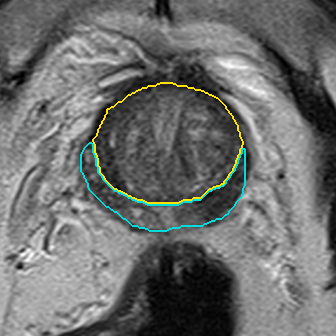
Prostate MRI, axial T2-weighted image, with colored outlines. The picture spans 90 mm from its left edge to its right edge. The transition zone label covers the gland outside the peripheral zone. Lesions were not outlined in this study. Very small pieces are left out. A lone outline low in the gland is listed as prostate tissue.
Outlined in cyan: the peripheral zone (PZ). The yellow line outlines the transition zone.
Level: mid-gland. On this slice the prostate is 44 mm wide and 40 mm front to back. The transition zone makes up about 75% of the gland's cross-section.